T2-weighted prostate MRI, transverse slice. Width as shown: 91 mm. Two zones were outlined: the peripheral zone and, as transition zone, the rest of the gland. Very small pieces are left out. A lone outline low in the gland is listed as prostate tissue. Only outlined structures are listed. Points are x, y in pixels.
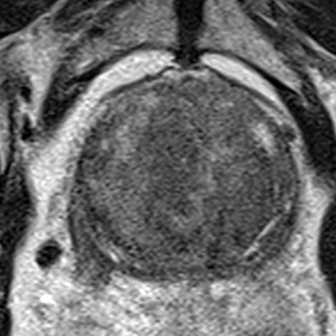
Findings: Level: mid-gland. Peripheral zone (PZ): (129, 271). The transition zone is at (186, 170).